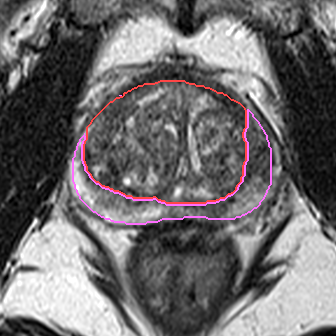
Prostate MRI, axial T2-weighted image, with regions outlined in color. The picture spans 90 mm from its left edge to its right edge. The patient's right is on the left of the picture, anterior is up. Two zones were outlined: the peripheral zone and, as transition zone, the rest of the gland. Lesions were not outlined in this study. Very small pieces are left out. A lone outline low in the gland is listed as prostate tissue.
Outlines: Magenta: the peripheral zone (PZ). Outlined in red: the transition zone (TZ).
This slice is at the mid-gland. The gland measures 54 mm transverse by 39 mm anteroposterior on this slice. About 70% of the gland's area here is transition zone.